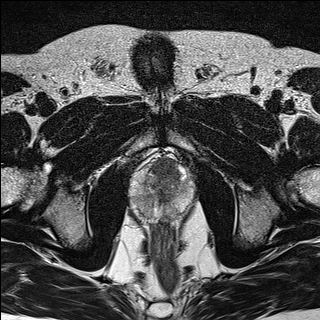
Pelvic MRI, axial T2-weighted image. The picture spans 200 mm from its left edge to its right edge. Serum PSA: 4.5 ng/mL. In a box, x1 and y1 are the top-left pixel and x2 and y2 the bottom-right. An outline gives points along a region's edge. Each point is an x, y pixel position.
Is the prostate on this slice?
Yes.
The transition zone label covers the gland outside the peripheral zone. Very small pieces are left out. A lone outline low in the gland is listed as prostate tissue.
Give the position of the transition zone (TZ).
Box x1=148 y1=159 x2=180 y2=200.
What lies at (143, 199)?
The peripheral zone (PZ).